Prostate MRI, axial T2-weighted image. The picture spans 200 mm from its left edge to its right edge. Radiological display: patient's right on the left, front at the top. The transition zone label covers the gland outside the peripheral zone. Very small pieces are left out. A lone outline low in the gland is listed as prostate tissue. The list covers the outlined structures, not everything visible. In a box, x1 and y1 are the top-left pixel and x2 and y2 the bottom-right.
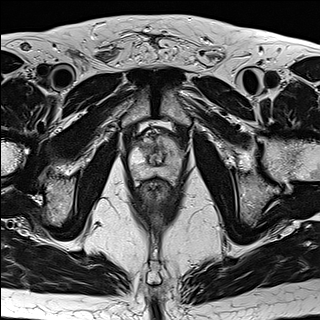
- Level: apex.
- The peripheral zone is at box x1=128 y1=136 x2=181 y2=180.
- Transition zone (TZ): box x1=144 y1=135 x2=166 y2=166.
- On this slice the prostate is 33 mm wide and 28 mm front to back.
- The peripheral zone is hyperintense to the transition zone.